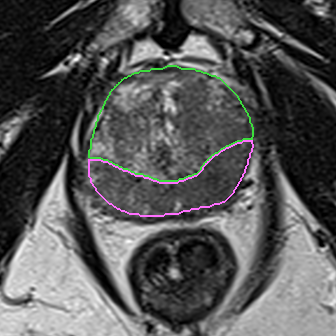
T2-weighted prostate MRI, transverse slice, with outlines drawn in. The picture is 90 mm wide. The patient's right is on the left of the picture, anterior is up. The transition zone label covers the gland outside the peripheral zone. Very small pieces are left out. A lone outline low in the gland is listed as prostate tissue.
- The magenta line outlines the peripheral zone.
- Green: the transition zone.
The transition zone makes up about 70% of the gland's cross-section.